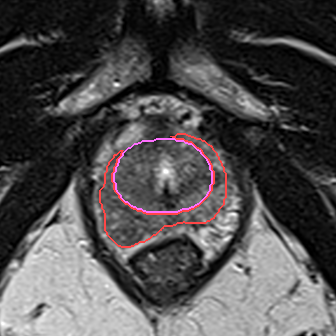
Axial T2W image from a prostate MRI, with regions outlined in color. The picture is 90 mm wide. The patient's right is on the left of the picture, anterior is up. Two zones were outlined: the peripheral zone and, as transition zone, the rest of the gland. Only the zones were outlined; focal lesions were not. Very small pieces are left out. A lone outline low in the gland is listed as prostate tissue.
- The red line outlines the peripheral zone.
- The magenta line outlines the transition zone (TZ).
The slice passes through the prostate at the apex. About 55% of the gland's area here is transition zone.